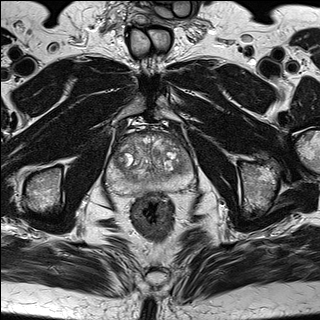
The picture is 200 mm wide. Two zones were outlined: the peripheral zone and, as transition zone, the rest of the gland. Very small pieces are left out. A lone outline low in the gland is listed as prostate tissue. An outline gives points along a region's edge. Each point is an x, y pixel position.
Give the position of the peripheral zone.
Outline 180,146 185,149 191,161 192,176 186,187 179,192 159,193 148,191 139,195 125,195 111,188 107,182 106,171 117,151 117,165 125,174 136,178 151,180 167,177 179,170 183,163 183,153.
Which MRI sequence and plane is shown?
Axial T2-weighted MRI of the prostate.
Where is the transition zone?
Outline 146,131 160,131 178,141 184,152 178,172 149,181 128,176 119,169 115,152 122,141 131,134.